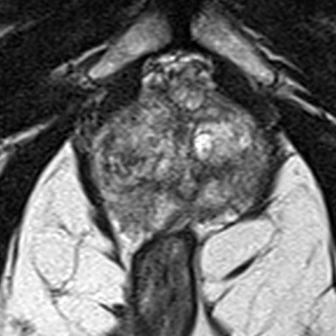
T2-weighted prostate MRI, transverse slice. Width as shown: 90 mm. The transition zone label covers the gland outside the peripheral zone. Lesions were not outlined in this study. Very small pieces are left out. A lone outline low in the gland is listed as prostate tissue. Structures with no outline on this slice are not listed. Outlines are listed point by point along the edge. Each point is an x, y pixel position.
Findings: Peripheral zone (PZ): outline (264, 137) (269, 161) (255, 194) (227, 215) (186, 225) (160, 227) (130, 215) (106, 196) (94, 169) (94, 147) (101, 141) (111, 161) (148, 190) (183, 190) (244, 169). Transition zone: outline (163, 86) (204, 88) (244, 107) (264, 136) (251, 165) (210, 186) (167, 193) (119, 172) (100, 146) (103, 121). The gland measures 47 mm transverse by 38 mm anteroposterior on this slice. The transition zone makes up about 65% of the gland's cross-section.